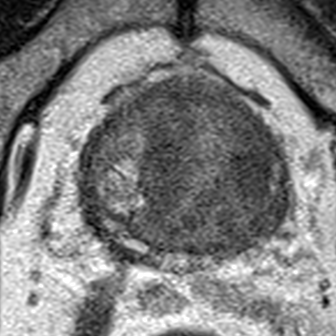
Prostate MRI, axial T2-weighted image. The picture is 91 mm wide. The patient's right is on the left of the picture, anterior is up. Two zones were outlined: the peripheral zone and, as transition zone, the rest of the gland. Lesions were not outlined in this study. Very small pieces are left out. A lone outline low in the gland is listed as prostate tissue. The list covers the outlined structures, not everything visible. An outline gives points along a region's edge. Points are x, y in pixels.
Position of the peripheral zone (PZ): outline 83,198 108,212 137,241 172,253 203,253 217,246 232,244 258,232 282,201 283,209 274,229 257,244 197,267 171,269 136,260 115,248 94,225. The transition zone (TZ) is at outline 170,70 220,74 257,98 287,175 286,195 260,233 204,254 141,245 79,187 84,152 107,111. About 90% of the gland's area here is transition zone.